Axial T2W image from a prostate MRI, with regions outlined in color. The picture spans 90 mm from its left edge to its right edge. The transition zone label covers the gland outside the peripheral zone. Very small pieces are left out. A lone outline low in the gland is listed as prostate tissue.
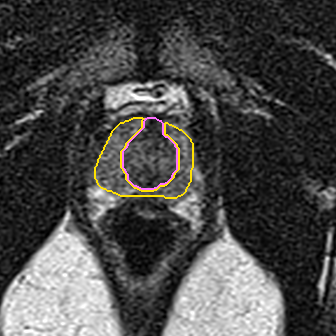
- The yellow line outlines the peripheral zone.
- Magenta: the transition zone.
Level: apex. About 45% of the gland's area here is transition zone. The peripheral zone is hyperintense to the transition zone.